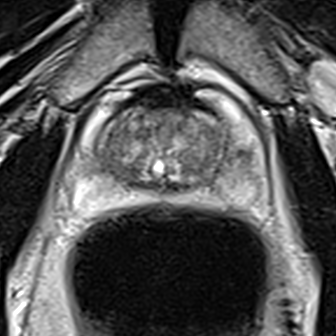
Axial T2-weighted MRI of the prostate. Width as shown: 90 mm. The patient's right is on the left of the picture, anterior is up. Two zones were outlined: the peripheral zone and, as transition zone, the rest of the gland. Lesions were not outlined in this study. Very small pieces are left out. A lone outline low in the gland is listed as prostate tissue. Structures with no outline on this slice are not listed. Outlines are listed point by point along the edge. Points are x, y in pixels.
The peripheral zone (PZ) is at outline (108, 108) (122, 109) (107, 121) (100, 134) (98, 150) (105, 167) (118, 180) (154, 192) (192, 191) (216, 180) (229, 152) (229, 129) (223, 113) (235, 117) (247, 127) (254, 145) (252, 179) (247, 194) (233, 208) (213, 213) (175, 208) (108, 210) (97, 206) (82, 194) (77, 184) (75, 148) (91, 118). The transition zone is at outline (131, 103) (223, 112) (231, 153) (218, 181) (153, 194) (111, 178) (98, 133). About 55% of the gland's area here is transition zone. The peripheral zone is hyperintense to the transition zone.